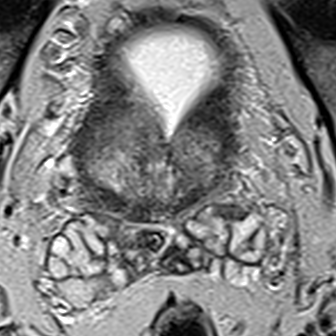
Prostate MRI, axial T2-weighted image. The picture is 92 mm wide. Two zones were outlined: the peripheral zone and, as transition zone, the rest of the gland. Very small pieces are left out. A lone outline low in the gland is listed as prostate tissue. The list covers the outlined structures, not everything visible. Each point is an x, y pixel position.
- The slice passes through the prostate at the base.
- Position of the transition zone: (130, 157).